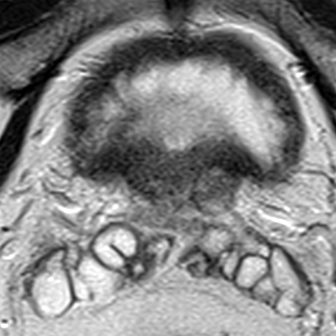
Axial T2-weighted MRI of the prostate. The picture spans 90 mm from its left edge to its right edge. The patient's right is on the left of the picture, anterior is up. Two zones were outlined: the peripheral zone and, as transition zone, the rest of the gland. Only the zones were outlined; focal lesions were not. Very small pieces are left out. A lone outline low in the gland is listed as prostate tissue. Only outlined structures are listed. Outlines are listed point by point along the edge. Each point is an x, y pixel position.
The slice passes through the prostate at the base. Position of the transition zone: outline 203,143 226,143 235,159 238,193 231,205 207,213 154,203 142,193 135,167 145,150 189,152.